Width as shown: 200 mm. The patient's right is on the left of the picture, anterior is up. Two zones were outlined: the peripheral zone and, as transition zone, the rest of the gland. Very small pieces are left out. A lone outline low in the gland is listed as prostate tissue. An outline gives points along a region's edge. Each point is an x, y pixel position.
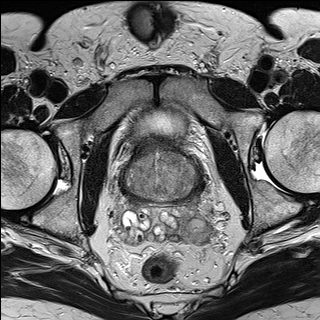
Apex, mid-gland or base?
Base.
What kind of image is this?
Prostate MRI, axial T2-weighted image.
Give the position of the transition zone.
Outline (162, 152) (177, 153) (190, 162) (195, 170) (191, 191) (164, 201) (131, 193) (125, 184) (128, 168) (143, 156).